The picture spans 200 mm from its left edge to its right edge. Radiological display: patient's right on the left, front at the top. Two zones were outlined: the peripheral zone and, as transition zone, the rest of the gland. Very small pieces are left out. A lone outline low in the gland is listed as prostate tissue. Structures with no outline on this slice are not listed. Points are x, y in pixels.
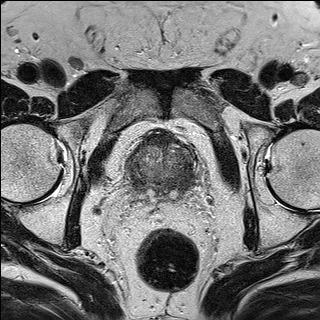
T2-weighted prostate MRI, transverse slice. Position of the transition zone (TZ): (161, 161).